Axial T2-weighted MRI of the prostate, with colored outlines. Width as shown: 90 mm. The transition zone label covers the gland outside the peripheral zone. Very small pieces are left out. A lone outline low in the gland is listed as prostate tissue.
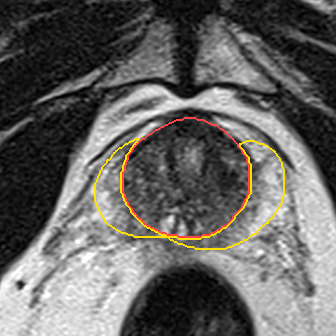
- Outlined in yellow: the peripheral zone (PZ).
- Outlined in red: the transition zone.
On this slice the prostate is 51 mm wide and 36 mm front to back. The transition zone makes up about 65% of the gland's cross-section. The peripheral zone is hyperintense to the transition zone.